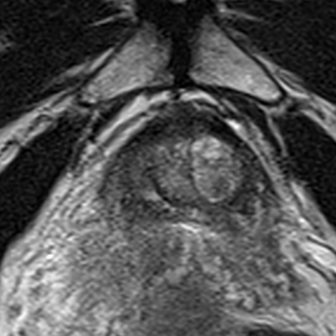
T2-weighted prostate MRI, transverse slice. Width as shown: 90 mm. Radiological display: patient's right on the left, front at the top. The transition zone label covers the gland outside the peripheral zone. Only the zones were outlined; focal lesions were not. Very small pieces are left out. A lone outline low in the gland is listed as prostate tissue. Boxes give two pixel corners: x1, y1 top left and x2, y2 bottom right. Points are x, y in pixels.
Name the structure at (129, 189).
The peripheral zone.
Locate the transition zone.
Box x1=136 y1=112 x2=247 y2=205.